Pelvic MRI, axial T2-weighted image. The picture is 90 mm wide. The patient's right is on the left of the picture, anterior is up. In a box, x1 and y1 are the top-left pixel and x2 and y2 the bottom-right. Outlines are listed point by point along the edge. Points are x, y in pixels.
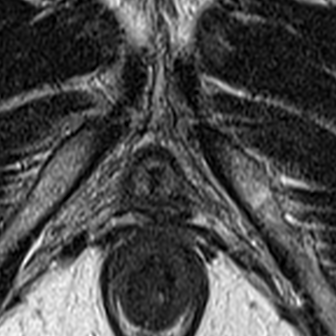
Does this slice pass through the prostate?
No. The slice lies below the apex of the gland.